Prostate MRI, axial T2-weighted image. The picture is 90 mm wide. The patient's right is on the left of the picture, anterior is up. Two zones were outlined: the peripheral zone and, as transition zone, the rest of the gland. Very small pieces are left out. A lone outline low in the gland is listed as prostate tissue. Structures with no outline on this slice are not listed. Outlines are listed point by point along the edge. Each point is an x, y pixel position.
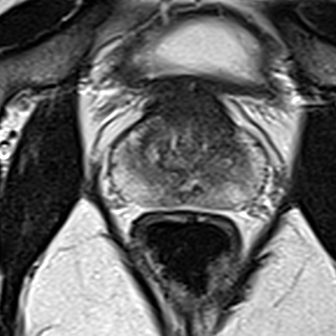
This slice is at the mid-gland. Peripheral zone: outline 132,128 138,128 142,136 137,165 150,184 178,194 192,194 229,182 242,169 238,131 244,131 263,154 261,186 249,198 221,208 141,203 116,183 112,170 116,144. Transition zone (TZ): outline 176,105 237,122 239,178 193,196 142,181 138,121. The gland measures 41 mm transverse by 27 mm anteroposterior on this slice. About 60% of the gland's area here is transition zone. The peripheral zone has higher T2 signal than the transition zone.